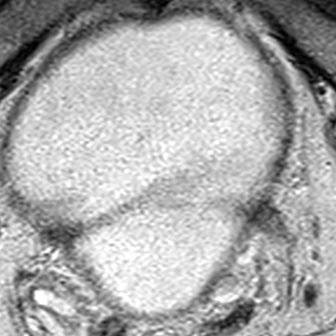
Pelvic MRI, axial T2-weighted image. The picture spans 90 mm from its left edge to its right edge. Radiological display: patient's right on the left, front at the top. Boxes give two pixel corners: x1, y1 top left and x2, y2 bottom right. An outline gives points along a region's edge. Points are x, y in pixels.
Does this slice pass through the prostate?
No. The slice is superior to the prostate base.